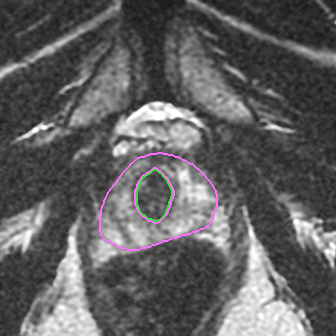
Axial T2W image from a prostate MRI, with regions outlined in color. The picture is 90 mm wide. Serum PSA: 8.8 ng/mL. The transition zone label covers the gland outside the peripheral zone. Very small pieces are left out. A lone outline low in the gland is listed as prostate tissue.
{"magenta": "peripheral zone", "green": "transition zone (TZ)"}